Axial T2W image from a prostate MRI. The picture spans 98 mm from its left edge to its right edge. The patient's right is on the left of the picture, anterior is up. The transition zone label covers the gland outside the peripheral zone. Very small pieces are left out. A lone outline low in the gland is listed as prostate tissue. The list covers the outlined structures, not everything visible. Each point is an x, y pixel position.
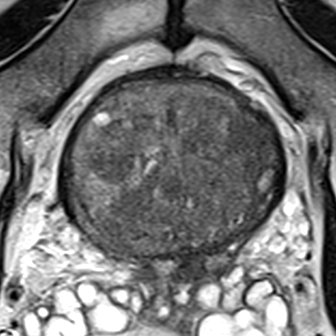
Transition zone: (173, 161).